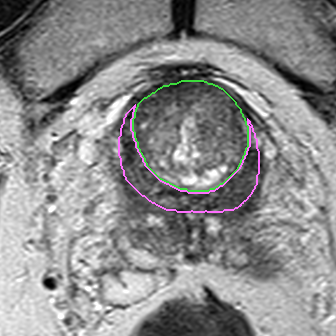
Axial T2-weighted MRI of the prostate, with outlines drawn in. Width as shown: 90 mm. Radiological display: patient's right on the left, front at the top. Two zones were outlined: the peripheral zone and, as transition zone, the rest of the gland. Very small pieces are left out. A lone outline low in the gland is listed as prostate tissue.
- Outlined in magenta: the peripheral zone.
- Outlined in green: the transition zone.
The slice passes through the prostate at the mid-gland. On this slice the prostate is 38 mm wide and 36 mm front to back.